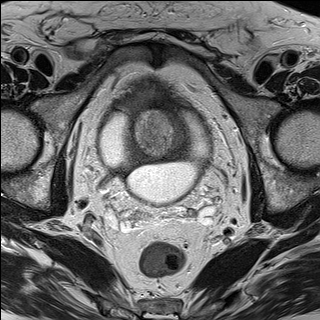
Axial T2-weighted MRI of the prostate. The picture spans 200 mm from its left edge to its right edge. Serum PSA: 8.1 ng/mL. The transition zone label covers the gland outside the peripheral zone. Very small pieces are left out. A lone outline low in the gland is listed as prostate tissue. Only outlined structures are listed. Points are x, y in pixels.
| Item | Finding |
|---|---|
| Level | base |
| Transition zone | (153, 133) |